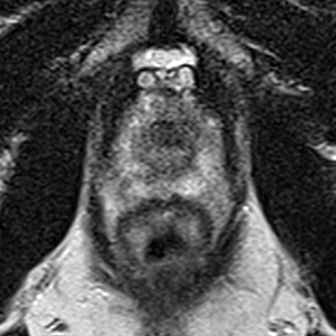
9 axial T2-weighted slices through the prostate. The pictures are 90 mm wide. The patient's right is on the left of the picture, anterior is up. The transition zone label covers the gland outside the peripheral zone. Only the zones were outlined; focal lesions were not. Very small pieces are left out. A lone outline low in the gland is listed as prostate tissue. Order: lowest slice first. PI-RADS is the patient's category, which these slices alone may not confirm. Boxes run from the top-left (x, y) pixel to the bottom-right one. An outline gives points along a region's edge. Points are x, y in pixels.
Picture 1, apex. Peripheral zone (PZ): box (108, 93) to (227, 200).
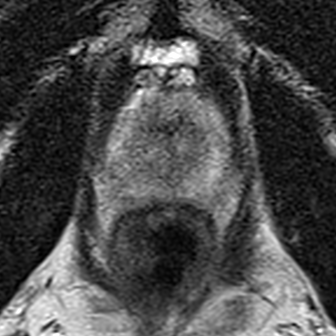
Picture 2, apex. Position of the peripheral zone (PZ): box (92, 86) to (239, 209).
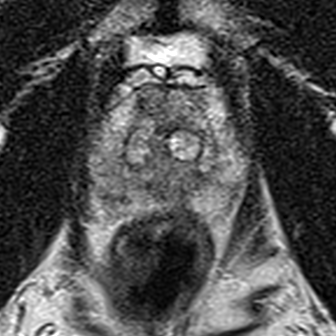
Picture 3, apex. The peripheral zone (PZ) is at outline 195,86 218,93 234,116 244,164 232,199 213,211 168,207 134,218 111,218 90,211 85,202 85,179 92,142 104,116 130,90 136,91 138,106 122,141 122,163 129,177 159,193 188,193 208,175 215,164 216,144.
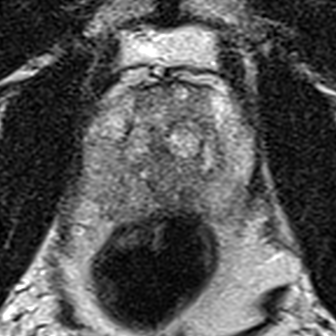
Picture 4, mid-gland. Position of the peripheral zone (PZ): outline 125,88 133,88 139,101 127,134 127,163 142,183 173,200 198,197 222,173 213,89 227,93 248,114 255,137 255,174 250,195 239,211 225,218 209,218 197,209 162,209 119,221 100,214 90,204 85,185 90,125.
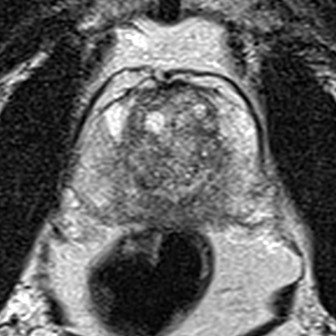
Picture 5, mid-gland. Peripheral zone (PZ): outline 200,86 236,102 260,129 262,171 250,207 213,225 113,223 97,216 78,192 76,160 97,116 130,93 136,105 122,153 127,177 143,193 164,200 192,200 217,183 225,160 223,130 213,101.
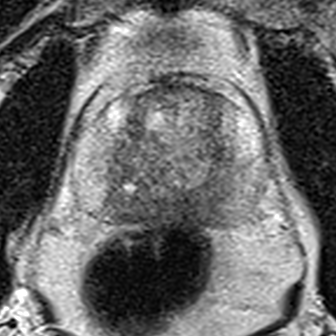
Picture 6, mid-gland. The peripheral zone (PZ) is at outline 140,85 152,86 132,105 122,125 120,154 127,180 152,200 179,202 200,195 220,159 220,97 248,116 267,150 272,185 250,218 232,225 114,221 83,207 73,182 78,149 104,111.
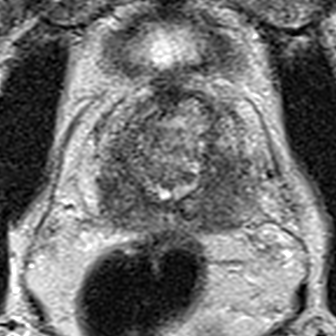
Picture 7, base. Position of the peripheral zone (PZ): outline 151,90 165,90 166,99 122,146 122,167 132,185 169,207 183,207 204,191 213,131 210,103 246,131 260,161 260,206 243,225 213,232 148,230 105,221 87,208 80,187 83,137 108,107.
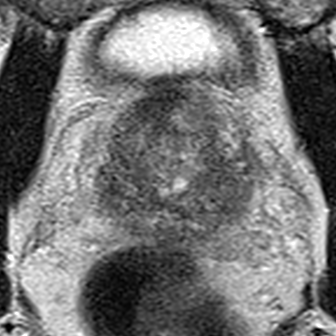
Picture 8, base. Peripheral zone (PZ): outline 216,112 239,131 251,159 253,192 232,218 203,235 150,239 120,232 88,212 80,199 76,172 85,147 108,121 113,122 113,133 106,148 106,168 113,189 126,204 142,211 175,211 202,200 220,182 231,159.
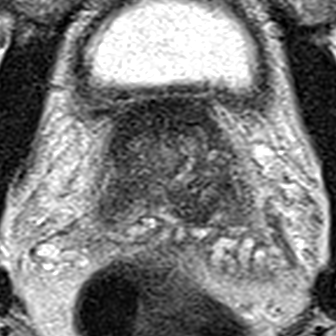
Picture 9, base. The transition zone is at box (104, 102) to (232, 216).
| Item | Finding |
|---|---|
| Gland | 53 x 38 mm (transverse x anteroposterior) at its widest |
| Transition zone | about 45% of the outlined gland |
| Peripheral zone | about 55% of the outlined gland |
| PI-RADS | 2 (clinically significant cancer unlikely) |